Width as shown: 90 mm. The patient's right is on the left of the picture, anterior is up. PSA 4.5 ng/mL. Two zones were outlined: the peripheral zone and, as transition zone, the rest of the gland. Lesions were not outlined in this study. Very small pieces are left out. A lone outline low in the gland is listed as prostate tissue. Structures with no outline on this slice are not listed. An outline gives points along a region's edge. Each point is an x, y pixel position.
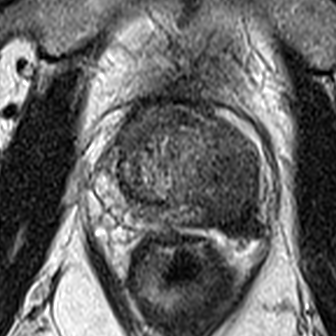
- Axial T2W image from a prostate MRI.
- Level: mid-gland.
- The peripheral zone (PZ) is at outline 222,122 247,134 259,148 255,228 250,234 230,237 216,230 144,232 126,229 110,215 96,191 96,172 110,148 117,145 117,176 135,199 151,206 174,206 206,183 215,165.
- Transition zone (TZ): outline 155,113 222,123 207,185 175,208 133,201 115,177 118,135.
- The gland measures 44 mm transverse by 33 mm anteroposterior on this slice.
- The transition zone makes up about 45% of the gland's cross-section.